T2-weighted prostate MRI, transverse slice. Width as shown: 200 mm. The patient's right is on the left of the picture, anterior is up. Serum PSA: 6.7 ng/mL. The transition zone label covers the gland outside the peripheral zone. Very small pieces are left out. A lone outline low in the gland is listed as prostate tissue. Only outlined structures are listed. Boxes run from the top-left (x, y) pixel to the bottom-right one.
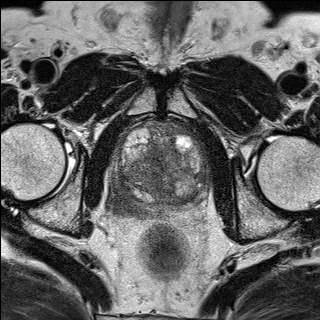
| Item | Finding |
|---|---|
| Transition zone (TZ) | box (118, 118) to (206, 203) |